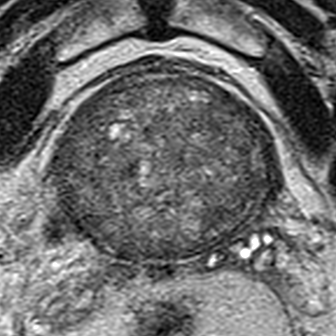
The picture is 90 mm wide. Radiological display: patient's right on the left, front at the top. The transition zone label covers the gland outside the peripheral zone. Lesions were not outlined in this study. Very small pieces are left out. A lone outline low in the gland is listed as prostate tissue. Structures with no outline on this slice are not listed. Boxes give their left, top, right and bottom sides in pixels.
Axial T2W image from a prostate MRI. Position of the transition zone: box left=65, top=82, right=264, bottom=254.